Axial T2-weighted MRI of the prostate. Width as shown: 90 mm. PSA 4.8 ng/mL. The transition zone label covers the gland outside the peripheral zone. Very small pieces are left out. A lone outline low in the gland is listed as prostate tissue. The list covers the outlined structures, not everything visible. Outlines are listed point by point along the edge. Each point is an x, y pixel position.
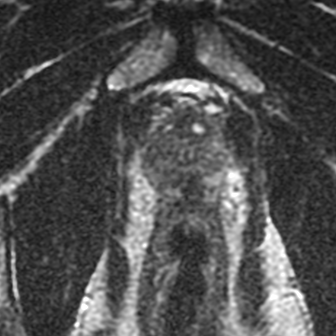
This slice is at the apex. Outlined prostate tissue: outline (187, 113) (215, 125) (219, 159) (206, 172) (164, 176) (149, 162) (150, 143) (169, 120).